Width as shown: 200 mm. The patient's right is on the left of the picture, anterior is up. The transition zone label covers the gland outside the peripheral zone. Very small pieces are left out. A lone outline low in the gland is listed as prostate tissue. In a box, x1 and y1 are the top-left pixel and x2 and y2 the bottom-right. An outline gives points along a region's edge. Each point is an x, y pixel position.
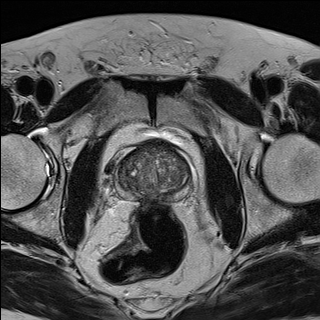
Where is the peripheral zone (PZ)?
Outline 122,160 119,177 120,182 125,189 133,188 144,192 169,194 177,191 184,186 191,177 192,186 182,200 174,203 146,200 126,200 120,197 116,190 114,180 115,170 118,163.
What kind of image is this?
Axial T2-weighted MRI of the prostate.
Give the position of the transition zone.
Box x1=119 y1=144 x2=191 y2=194.
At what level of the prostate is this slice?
Mid-gland.